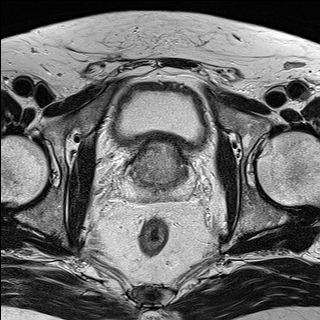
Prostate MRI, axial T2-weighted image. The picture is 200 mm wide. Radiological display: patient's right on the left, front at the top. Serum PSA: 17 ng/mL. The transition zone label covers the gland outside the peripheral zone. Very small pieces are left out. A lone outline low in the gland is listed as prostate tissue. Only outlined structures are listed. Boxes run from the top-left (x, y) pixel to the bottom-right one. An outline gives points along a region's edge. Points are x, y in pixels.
Peripheral zone: outline 187,158 193,169 194,188 191,195 186,199 177,202 132,201 126,199 121,194 124,176 130,165 134,177 141,183 154,187 166,188 181,182. Transition zone (TZ): box (130, 141) to (187, 188). On this slice the prostate is 46 mm wide and 38 mm front to back. The peripheral zone has higher T2 signal than the transition zone.